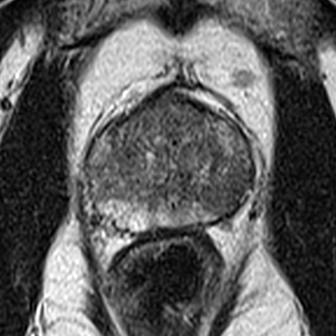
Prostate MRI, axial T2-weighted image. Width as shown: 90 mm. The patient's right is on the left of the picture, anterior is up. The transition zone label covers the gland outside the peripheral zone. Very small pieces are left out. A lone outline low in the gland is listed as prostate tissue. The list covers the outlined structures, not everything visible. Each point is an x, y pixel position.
Findings: The slice passes through the prostate at the mid-gland. Position of the peripheral zone (PZ): (111, 199). The transition zone is at (172, 151). The gland measures 44 mm transverse by 36 mm anteroposterior on this slice. About 75% of the gland's area here is transition zone. The peripheral zone is hyperintense to the transition zone.